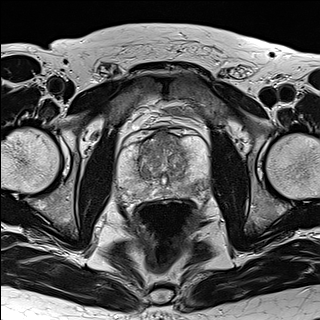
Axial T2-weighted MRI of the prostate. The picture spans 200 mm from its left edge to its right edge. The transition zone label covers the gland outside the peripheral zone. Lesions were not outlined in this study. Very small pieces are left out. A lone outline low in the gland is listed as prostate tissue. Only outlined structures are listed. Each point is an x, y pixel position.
The slice passes through the prostate at the mid-gland. The peripheral zone (PZ) is at (131, 179). Position of the transition zone: (162, 159). The gland measures 59 mm transverse by 41 mm anteroposterior on this slice. The transition zone makes up about 40% of the gland's cross-section. The peripheral zone is hyperintense to the transition zone.